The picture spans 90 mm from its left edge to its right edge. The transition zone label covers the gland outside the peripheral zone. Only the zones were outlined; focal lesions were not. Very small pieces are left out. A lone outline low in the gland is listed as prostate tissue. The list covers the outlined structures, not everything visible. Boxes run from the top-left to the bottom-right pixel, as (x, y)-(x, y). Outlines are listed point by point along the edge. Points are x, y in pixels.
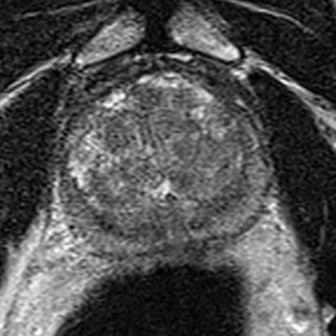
Prostate MRI, axial T2-weighted image. Peripheral zone (PZ): outline (246, 129) (264, 153) (268, 179) (264, 199) (257, 211) (233, 231) (186, 238) (164, 250) (128, 257) (94, 245) (77, 228) (66, 208) (61, 186) (64, 164) (68, 178) (87, 209) (100, 224) (120, 236) (143, 238) (205, 222) (224, 210) (243, 184). Transition zone: box (65, 79)-(245, 238).